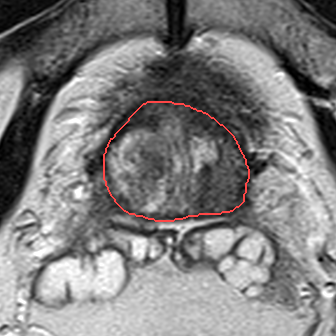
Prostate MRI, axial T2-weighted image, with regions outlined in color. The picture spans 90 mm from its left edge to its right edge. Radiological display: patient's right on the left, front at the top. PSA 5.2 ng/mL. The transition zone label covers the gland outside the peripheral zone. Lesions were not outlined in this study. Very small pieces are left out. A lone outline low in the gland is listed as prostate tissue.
The red line outlines the transition zone (TZ).
This slice is at the base.